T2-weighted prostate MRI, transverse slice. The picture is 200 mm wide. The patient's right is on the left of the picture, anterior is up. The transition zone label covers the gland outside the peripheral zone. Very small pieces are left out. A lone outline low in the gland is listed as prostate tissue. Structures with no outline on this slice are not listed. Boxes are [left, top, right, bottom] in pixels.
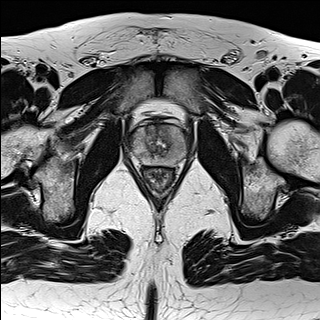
Peripheral zone: box [131, 128, 186, 165]. The transition zone is at box [144, 125, 174, 155]. On this slice the prostate is 34 mm wide and 25 mm front to back. The peripheral zone has higher T2 signal than the transition zone.